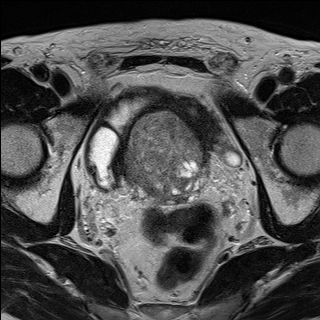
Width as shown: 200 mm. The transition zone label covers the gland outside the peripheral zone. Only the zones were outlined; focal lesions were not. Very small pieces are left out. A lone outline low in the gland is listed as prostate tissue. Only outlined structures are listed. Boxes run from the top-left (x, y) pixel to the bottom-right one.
Findings: Prostate MRI, axial T2-weighted image. The transition zone (TZ) is at box (123, 110) to (208, 203).